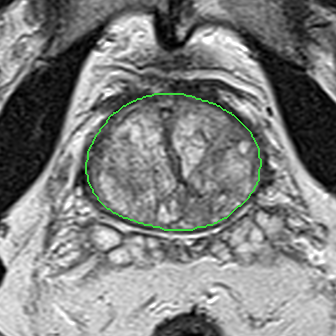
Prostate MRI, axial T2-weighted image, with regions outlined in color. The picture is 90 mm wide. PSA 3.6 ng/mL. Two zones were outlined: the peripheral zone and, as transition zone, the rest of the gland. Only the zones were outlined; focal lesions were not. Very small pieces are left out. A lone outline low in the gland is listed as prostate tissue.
{"green": "transition zone"}